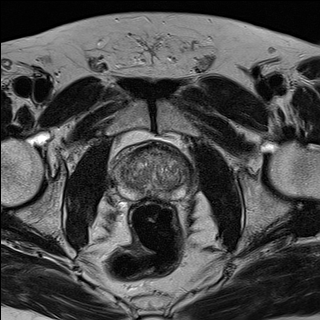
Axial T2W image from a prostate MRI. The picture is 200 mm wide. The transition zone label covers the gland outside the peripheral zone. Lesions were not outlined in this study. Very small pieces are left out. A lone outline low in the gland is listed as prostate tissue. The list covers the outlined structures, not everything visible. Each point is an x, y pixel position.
Findings: Level: mid-gland. Peripheral zone (PZ): (178, 193). Position of the transition zone (TZ): (156, 167). On this slice the prostate is 49 mm wide and 34 mm front to back. The transition zone makes up about 60% of the gland's cross-section.